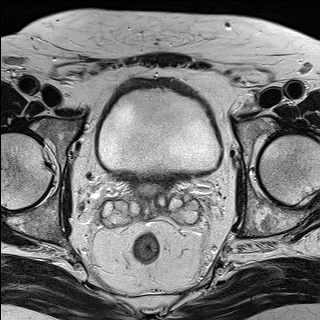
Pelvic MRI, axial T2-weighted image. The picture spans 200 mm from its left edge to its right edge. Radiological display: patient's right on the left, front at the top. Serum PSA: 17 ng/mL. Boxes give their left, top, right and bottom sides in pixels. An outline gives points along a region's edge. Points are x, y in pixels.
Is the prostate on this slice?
This slice does not pass through the prostate. The slice lies above the base of the gland.